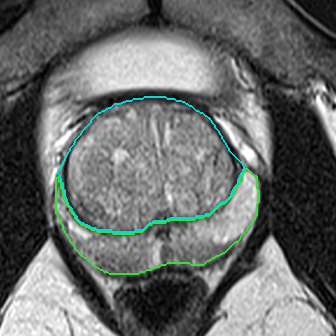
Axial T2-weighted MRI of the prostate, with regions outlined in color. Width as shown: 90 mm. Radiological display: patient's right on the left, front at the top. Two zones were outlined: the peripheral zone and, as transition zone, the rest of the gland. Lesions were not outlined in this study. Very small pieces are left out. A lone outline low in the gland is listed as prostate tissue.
- The green line outlines the peripheral zone (PZ).
- Cyan: the transition zone.
The slice passes through the prostate at the mid-gland. The transition zone makes up about 65% of the gland's cross-section.